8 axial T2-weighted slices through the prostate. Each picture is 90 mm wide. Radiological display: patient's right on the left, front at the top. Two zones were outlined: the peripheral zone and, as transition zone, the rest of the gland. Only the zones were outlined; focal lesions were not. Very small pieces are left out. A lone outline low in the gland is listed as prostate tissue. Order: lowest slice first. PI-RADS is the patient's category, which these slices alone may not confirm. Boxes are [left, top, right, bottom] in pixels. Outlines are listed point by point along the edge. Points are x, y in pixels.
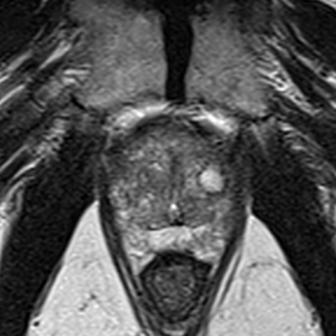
Picture 1, apex. Peripheral zone (PZ): outline 233,173 238,176 238,192 231,220 219,237 195,249 174,252 133,249 114,225 114,208 119,208 137,226 194,228 210,217.
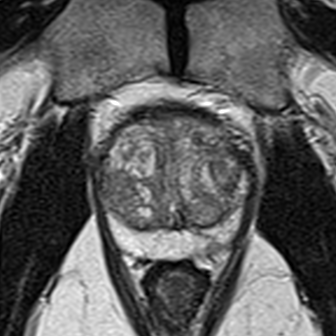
Picture 2, apex. The peripheral zone (PZ) is at outline 248,164 249,198 235,235 222,246 183,261 138,261 126,256 110,237 103,210 137,228 210,226 228,211 238,177.
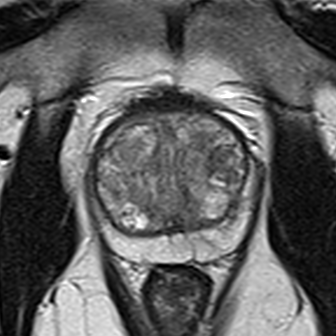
Picture 3, mid-gland. Peripheral zone (PZ): outline 248,152 261,178 252,224 235,251 200,263 140,263 124,258 105,244 95,219 91,190 123,233 159,235 210,226 218,223 238,198 247,175.
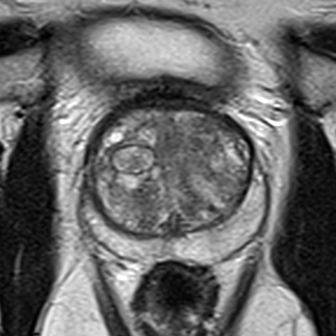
Picture 4, mid-gland. The peripheral zone (PZ) is at outline 258,159 268,192 259,229 238,251 218,261 131,259 105,247 86,223 81,207 84,190 95,198 103,218 130,235 178,235 208,226 238,208.
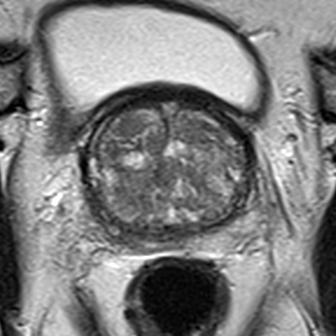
Picture 5, mid-gland. The peripheral zone (PZ) is at outline 251,178 256,226 247,235 228,245 145,249 122,240 105,228 102,221 105,212 127,228 162,238 197,235 220,221 238,205.
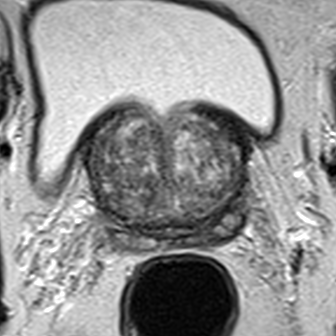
Picture 6, mid-gland. The peripheral zone (PZ) is at outline 243,191 247,192 245,218 237,230 218,240 175,242 115,220 146,228 187,226.
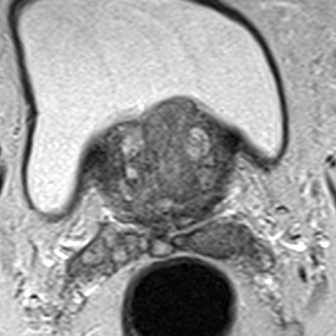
Picture 7, base. The transition zone (TZ) is at box [93, 95, 233, 224].
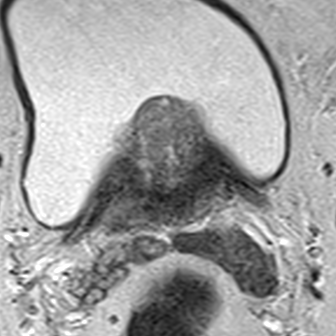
Picture 8, base. Transition zone (TZ): box [130, 98, 205, 191].
- At its widest the gland measures about 50 mm transverse by 43 mm anteroposterior.
- The transition zone accounts for about 80% of the outlined gland volume.
- PI-RADS 2: clinically significant cancer unlikely.